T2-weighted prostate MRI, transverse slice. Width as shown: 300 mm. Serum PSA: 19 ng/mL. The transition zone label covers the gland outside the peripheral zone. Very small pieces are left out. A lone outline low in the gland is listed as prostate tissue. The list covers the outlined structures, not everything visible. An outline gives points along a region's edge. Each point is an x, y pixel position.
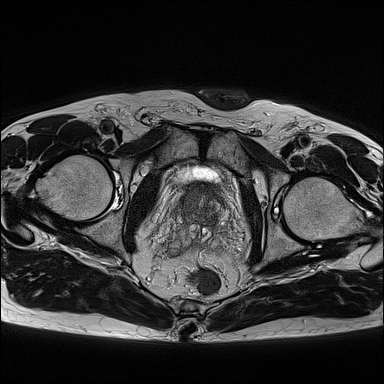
The transition zone is at outline (195, 186) (209, 187) (221, 199) (222, 213) (212, 225) (194, 224) (181, 212) (182, 197).